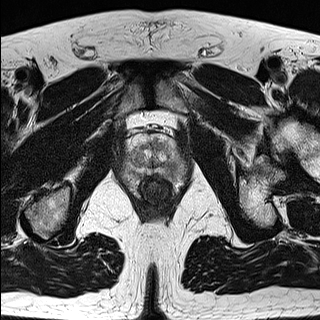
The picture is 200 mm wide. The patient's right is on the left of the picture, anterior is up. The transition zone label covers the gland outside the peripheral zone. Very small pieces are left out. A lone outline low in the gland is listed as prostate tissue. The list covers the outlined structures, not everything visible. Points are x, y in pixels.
Findings: Prostate MRI, axial T2-weighted image. Level: apex. Position of the outlined prostate tissue: (149, 153).